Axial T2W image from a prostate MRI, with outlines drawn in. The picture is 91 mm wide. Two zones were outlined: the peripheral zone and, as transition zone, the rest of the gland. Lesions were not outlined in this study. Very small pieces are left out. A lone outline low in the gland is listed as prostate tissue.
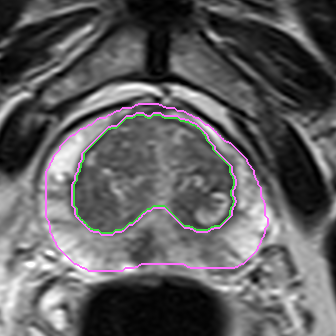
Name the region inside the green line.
The transition zone (TZ).
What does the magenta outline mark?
The peripheral zone.
On this slice the prostate is 61 mm wide and 46 mm front to back. The transition zone makes up about 50% of the gland's cross-section. The peripheral zone has higher T2 signal than the transition zone.